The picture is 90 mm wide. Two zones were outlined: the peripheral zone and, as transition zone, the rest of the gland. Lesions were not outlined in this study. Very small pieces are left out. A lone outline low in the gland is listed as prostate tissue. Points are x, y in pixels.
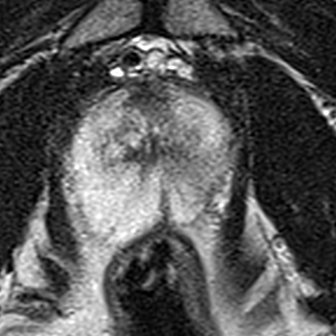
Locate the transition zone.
(148, 137).
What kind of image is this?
Axial T2-weighted MRI of the prostate.
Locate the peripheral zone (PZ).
(117, 210).